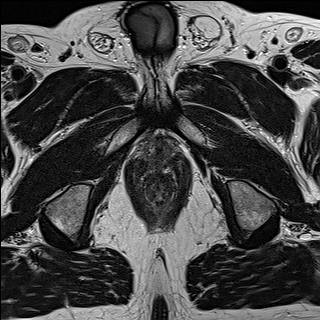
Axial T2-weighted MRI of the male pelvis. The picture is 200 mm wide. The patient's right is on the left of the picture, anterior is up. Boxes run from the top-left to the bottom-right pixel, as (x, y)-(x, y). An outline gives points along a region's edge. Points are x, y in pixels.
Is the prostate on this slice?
No. The slice is inferior to the prostate apex.